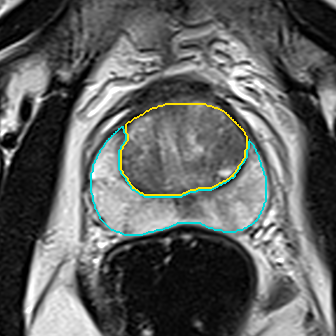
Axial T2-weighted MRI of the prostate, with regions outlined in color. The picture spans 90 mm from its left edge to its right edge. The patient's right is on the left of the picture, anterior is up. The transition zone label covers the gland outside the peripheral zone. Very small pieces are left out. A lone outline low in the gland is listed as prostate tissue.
Outlines: Outlined in cyan: the peripheral zone (PZ). The yellow line outlines the transition zone.
This slice is at the mid-gland. About 50% of the gland's area here is transition zone. The peripheral zone has higher T2 signal than the transition zone.